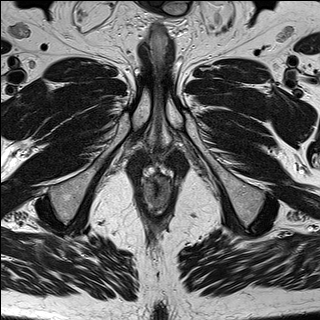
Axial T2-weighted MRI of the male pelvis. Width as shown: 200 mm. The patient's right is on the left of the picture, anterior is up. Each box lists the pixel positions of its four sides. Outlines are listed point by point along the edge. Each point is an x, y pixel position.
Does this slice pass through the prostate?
No. The slice is inferior to the prostate apex.